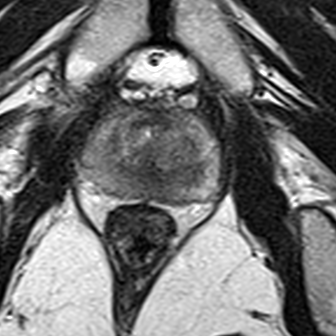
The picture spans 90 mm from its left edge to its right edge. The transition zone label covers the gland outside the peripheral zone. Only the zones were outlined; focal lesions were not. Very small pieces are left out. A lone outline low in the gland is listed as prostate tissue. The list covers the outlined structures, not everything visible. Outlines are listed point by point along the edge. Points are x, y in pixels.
{"study": "Prostate MRI, axial T2-weighted image", "level": "mid-gland", "peripheral zone (PZ)": "outline 122,109 138,109 126,116 104,142 104,161 117,176 155,188 171,186 184,190 196,183 202,170 197,145 165,114 187,111 199,116 218,142 223,171 215,190 206,199 187,202 161,202 144,195 127,199 99,192 83,174 80,163 83,148 92,128 106,116", "transition zone": "outline 137,110 171,117 198,144 203,171 191,189 144,187 105,166 105,137", "gland size": "38 x 25 mm (transverse x anteroposterior)"}